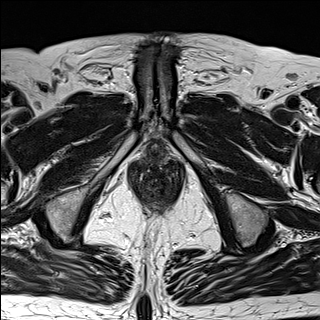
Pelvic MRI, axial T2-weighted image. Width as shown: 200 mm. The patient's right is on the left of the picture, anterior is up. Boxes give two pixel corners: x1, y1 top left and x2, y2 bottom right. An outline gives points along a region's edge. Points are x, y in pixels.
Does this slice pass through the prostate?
No. The slice is inferior to the prostate apex.